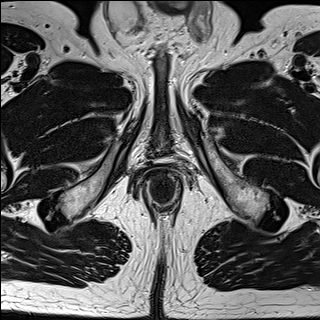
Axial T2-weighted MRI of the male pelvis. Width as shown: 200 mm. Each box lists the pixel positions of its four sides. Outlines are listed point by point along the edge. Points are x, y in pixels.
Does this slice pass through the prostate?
The prostate is not on this slice. The slice is inferior to the prostate apex.